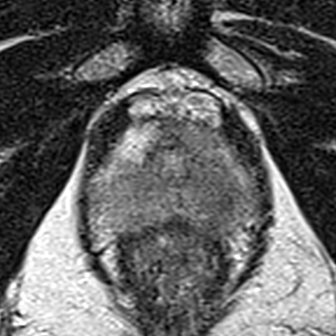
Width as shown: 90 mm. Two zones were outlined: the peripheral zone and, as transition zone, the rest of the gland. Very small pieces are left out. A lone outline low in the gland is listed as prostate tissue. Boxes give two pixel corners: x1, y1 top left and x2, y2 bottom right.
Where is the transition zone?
Box x1=147 y1=134 x2=189 y2=190.
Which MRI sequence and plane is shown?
Axial T2-weighted MRI of the prostate.
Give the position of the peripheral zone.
Box x1=91 y1=122 x2=247 y2=244.